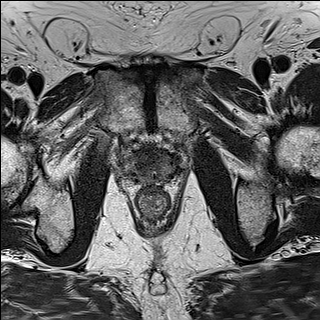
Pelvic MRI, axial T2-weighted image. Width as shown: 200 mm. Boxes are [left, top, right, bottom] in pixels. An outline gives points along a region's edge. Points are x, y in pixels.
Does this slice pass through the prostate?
Yes.
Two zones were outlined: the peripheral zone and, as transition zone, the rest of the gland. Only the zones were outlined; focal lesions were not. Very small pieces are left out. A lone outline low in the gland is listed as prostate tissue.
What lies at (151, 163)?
The prostate.
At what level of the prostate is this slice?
Apex.